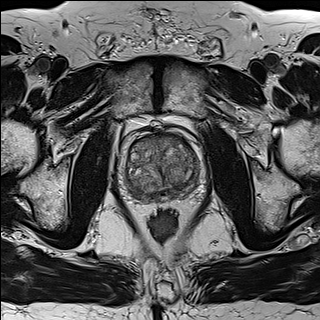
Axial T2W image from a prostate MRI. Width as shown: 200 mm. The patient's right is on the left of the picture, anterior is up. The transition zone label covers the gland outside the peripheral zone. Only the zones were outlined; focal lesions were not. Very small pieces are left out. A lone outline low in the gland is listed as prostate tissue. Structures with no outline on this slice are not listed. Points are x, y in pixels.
- Position of the transition zone: (161, 163).